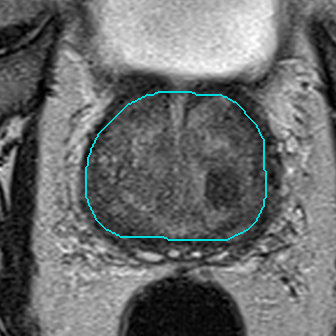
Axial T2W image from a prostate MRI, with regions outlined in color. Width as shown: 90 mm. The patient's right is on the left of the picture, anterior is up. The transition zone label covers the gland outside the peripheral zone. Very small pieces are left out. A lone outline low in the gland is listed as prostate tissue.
Outlines: Cyan: the transition zone (TZ).